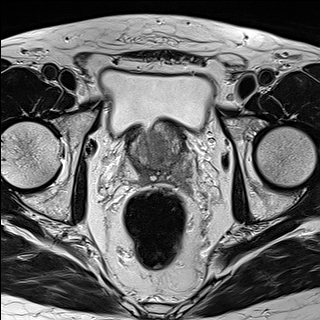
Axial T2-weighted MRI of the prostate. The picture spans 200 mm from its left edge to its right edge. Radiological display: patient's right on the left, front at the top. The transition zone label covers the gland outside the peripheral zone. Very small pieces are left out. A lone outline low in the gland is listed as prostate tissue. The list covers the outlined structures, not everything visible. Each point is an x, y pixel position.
This slice is at the base. Position of the transition zone (TZ): (160, 150).